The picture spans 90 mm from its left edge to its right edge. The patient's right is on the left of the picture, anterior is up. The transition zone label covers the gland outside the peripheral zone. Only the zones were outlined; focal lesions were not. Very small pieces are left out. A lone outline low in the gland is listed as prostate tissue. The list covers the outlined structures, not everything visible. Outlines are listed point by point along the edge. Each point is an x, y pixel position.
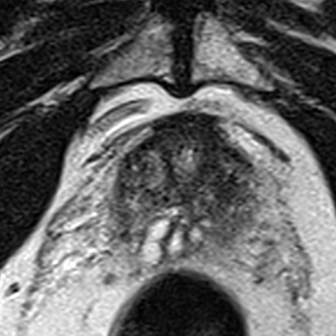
- Axial T2W image from a prostate MRI.
- Level: base.
- The transition zone (TZ) is at outline (183, 117) (221, 128) (240, 152) (250, 171) (240, 206) (160, 209) (126, 197) (126, 156).